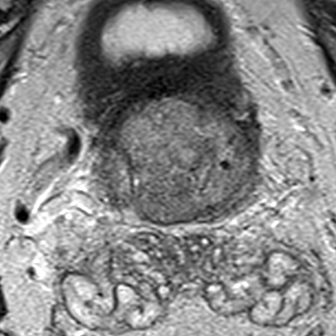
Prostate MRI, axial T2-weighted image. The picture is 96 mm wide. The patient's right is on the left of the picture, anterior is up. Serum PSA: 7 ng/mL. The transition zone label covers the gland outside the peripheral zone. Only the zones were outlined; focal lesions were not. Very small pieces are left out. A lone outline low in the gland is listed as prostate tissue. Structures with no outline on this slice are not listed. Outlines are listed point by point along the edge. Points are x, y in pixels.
Transition zone: outline (177, 94) (233, 116) (252, 142) (252, 171) (215, 212) (156, 225) (110, 202) (101, 147) (131, 105).